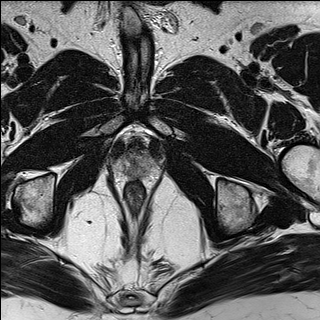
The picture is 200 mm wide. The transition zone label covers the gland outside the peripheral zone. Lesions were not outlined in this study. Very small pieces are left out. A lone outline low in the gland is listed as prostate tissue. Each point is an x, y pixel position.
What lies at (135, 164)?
The peripheral zone (PZ).
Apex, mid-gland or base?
Apex.
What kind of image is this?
Axial T2-weighted MRI of the prostate.